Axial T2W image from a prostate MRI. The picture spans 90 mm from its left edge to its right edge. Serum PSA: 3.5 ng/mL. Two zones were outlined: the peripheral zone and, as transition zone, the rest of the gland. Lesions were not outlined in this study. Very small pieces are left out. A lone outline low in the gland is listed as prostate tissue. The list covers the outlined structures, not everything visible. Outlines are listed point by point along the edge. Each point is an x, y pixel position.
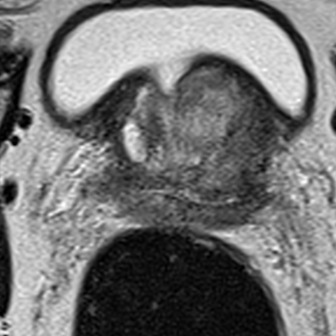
- The transition zone is at outline (193, 68) (231, 72) (255, 90) (262, 108) (255, 170) (226, 189) (130, 179) (110, 146) (120, 109) (145, 84) (173, 95).